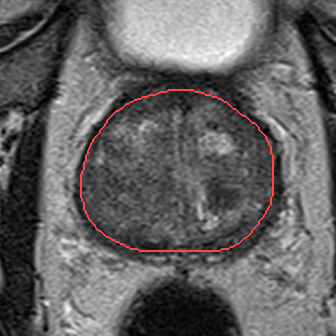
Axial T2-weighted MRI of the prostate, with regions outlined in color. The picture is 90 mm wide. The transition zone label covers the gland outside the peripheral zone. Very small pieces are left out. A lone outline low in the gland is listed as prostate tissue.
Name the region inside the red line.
The transition zone (TZ).